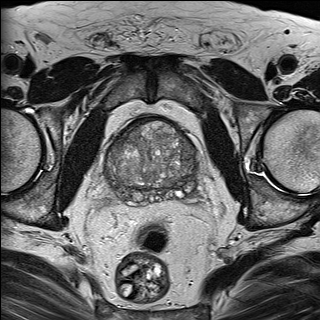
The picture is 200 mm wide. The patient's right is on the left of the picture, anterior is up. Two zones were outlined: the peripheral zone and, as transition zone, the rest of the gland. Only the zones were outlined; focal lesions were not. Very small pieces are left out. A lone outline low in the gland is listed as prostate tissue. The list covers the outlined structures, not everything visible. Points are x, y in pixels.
Prostate MRI, axial T2-weighted image. Position of the transition zone (TZ): (149, 152).